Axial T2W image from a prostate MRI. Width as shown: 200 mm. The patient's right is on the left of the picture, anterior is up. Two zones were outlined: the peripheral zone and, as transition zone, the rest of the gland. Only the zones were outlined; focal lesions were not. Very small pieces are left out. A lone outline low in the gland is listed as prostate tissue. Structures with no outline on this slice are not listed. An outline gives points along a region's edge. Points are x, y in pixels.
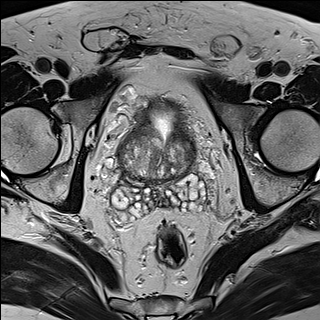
- This slice is at the base.
- The peripheral zone is at outline 137,179 144,181 164,181 169,180 160,185 153,185 152,184 143,183.
- The transition zone is at outline 139,132 155,133 165,144 172,137 188,141 193,149 193,162 188,170 178,178 165,181 134,178 125,167 121,151 126,139.
- On this slice the prostate is 45 mm wide and 33 mm front to back.